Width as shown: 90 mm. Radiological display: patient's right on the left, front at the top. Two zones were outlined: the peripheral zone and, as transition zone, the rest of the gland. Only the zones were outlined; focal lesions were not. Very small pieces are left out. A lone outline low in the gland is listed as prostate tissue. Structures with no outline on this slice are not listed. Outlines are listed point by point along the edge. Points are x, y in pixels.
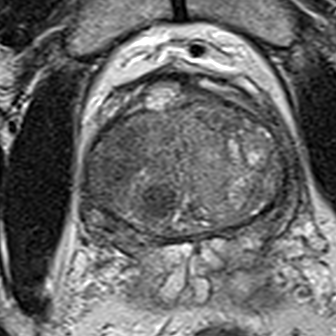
- Axial T2W image from a prostate MRI.
- Transition zone: outline 157,84 238,103 271,127 287,179 257,223 159,242 116,227 94,208 87,168 97,144.